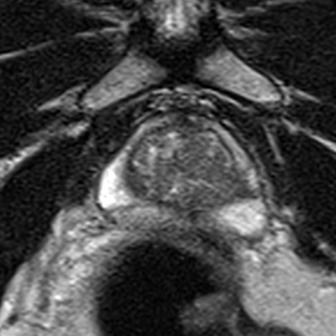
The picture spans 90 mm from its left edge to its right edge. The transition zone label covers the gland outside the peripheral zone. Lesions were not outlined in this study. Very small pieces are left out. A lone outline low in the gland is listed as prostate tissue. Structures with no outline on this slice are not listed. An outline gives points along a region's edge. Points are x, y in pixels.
- T2-weighted prostate MRI, transverse slice.
- Position of the peripheral zone (PZ): outline 166,111 175,118 150,131 132,155 132,174 140,188 186,208 217,208 242,195 244,183 226,145 210,126 191,119 189,113 207,115 235,134 251,161 265,206 263,231 246,238 191,224 123,226 107,219 95,193 102,176 137,127 151,115.
- The transition zone is at outline 169,110 185,110 216,131 242,176 240,198 218,208 185,208 140,189 132,175 132,154 149,131 175,117.
- The gland measures 46 mm transverse by 34 mm anteroposterior on this slice.
- The transition zone makes up about 50% of the gland's cross-section.
- The peripheral zone is hyperintense to the transition zone.